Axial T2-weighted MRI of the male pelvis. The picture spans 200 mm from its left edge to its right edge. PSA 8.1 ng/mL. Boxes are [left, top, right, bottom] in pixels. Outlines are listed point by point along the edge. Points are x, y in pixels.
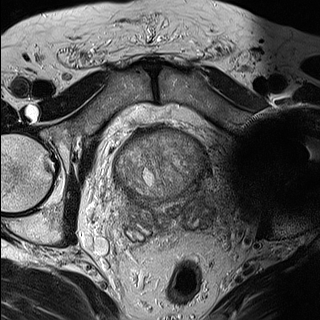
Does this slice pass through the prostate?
Yes.
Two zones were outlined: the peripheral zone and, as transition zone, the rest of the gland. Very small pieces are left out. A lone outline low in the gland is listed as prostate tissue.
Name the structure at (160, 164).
The transition zone.